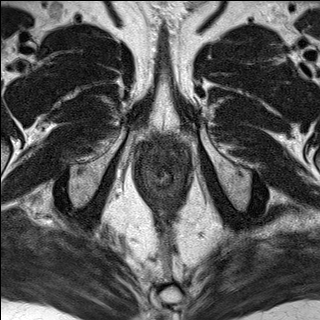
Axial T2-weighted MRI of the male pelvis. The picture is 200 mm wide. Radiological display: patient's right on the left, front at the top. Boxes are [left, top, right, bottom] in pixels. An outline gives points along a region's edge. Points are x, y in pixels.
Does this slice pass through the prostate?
No. The slice lies below the apex of the gland.